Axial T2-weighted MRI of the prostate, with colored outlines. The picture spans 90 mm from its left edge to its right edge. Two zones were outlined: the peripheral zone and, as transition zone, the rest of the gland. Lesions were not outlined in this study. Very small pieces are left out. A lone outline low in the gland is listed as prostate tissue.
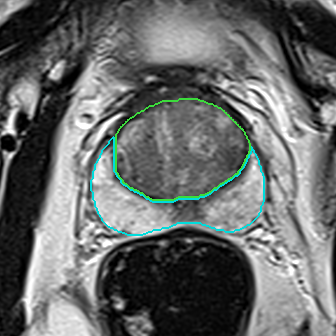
{"cyan": "peripheral zone", "green": "transition zone"}